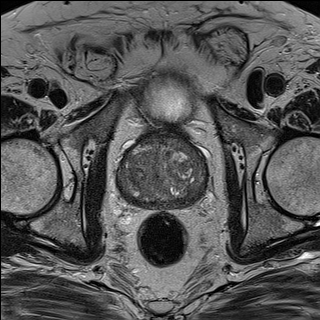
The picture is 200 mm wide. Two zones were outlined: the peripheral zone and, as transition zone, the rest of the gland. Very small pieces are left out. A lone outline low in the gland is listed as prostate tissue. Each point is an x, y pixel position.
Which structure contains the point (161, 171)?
The transition zone (TZ).
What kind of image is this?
Axial T2-weighted MRI of the prostate.